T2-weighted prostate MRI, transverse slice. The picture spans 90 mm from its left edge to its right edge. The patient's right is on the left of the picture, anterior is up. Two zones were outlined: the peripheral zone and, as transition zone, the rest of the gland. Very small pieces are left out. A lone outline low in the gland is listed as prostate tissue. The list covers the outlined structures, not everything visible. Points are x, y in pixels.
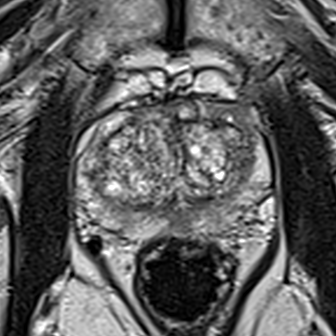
Findings: Peripheral zone: (223, 214). The transition zone is at (182, 153). About 60% of the gland's area here is transition zone.